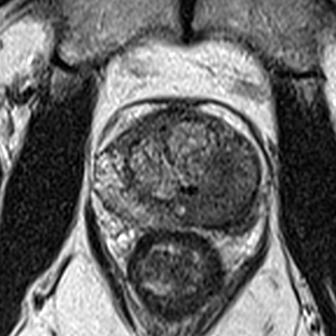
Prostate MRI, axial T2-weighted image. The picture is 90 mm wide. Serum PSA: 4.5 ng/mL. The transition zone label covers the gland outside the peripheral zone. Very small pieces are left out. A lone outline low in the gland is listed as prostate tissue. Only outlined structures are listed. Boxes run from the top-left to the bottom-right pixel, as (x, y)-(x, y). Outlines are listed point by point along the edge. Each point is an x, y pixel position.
The slice passes through the prostate at the mid-gland. Position of the peripheral zone (PZ): outline (221, 127) (245, 139) (257, 158) (259, 208) (249, 227) (240, 232) (208, 227) (136, 227) (105, 209) (94, 189) (94, 165) (110, 141) (114, 139) (126, 153) (126, 177) (140, 197) (154, 204) (178, 204) (188, 199) (206, 176) (220, 143). The transition zone (TZ) is at box (115, 118)-(220, 204). The transition zone makes up about 45% of the gland's cross-section.